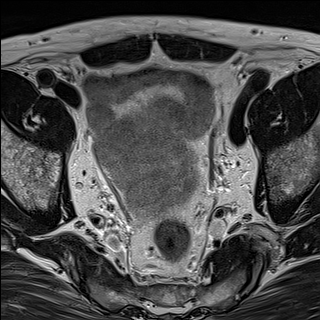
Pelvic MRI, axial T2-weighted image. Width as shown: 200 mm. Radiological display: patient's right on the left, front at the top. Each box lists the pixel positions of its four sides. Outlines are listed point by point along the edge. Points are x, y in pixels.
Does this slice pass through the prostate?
This slice does not pass through the prostate. The slice is superior to the prostate base.